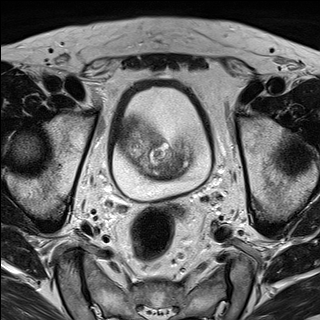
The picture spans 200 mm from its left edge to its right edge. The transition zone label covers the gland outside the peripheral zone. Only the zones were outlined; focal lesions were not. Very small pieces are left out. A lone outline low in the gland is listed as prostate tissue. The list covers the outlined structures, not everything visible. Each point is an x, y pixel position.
- Prostate MRI, axial T2-weighted image.
- The slice passes through the prostate at the base.
- The transition zone is at (155, 155).